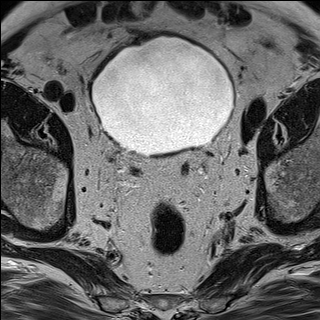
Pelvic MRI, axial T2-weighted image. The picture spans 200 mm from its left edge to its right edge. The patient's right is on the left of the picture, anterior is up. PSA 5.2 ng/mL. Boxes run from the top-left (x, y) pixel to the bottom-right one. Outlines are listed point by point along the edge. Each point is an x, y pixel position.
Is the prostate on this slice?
No. The slice lies above the base of the gland.